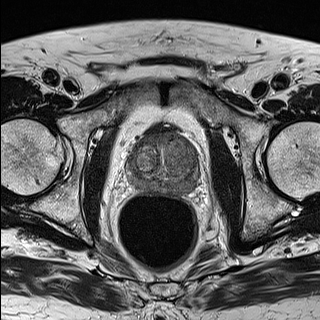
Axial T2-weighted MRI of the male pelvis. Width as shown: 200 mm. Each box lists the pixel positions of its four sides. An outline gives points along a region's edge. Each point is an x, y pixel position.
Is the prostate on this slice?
Yes.
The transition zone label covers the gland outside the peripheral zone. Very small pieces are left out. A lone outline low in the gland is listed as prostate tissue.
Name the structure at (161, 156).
The transition zone.
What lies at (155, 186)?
The peripheral zone.
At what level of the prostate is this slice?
Mid-gland.